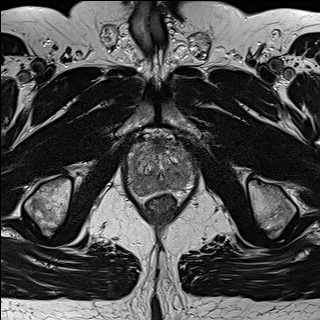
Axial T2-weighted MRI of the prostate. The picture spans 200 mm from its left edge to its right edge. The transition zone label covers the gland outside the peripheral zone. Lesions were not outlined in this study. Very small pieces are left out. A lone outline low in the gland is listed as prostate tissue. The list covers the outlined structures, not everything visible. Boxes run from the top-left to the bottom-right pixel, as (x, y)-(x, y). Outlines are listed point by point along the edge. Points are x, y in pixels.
Peripheral zone: outline (179, 153) (185, 159) (188, 170) (190, 172) (189, 181) (181, 189) (162, 188) (147, 197) (139, 196) (131, 189) (132, 183) (130, 173) (132, 171) (132, 165) (137, 169) (138, 173) (143, 177) (149, 179) (171, 178) (177, 175) (182, 168) (182, 161). Position of the transition zone (TZ): box (133, 144)-(182, 179). On this slice the prostate is 38 mm wide and 33 mm front to back. The transition zone makes up about 60% of the gland's cross-section.